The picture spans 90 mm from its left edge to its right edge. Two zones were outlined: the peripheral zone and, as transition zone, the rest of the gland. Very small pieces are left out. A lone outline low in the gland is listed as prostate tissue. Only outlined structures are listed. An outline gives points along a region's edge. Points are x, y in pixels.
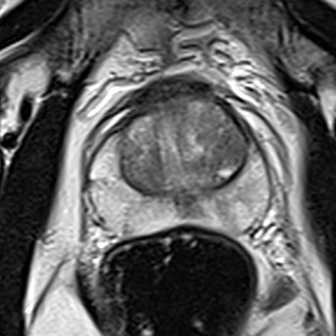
- Prostate MRI, axial T2-weighted image.
- The slice passes through the prostate at the mid-gland.
- Peripheral zone (PZ): outline (122, 126) (127, 140) (120, 169) (145, 196) (181, 196) (225, 182) (246, 157) (249, 139) (267, 176) (267, 202) (258, 221) (236, 233) (200, 224) (178, 224) (143, 236) (111, 231) (94, 209) (90, 173) (99, 150).
- The transition zone (TZ) is at outline (165, 102) (206, 102) (245, 129) (249, 149) (235, 178) (182, 197) (132, 190) (119, 170) (124, 124).
- The peripheral zone is hyperintense to the transition zone.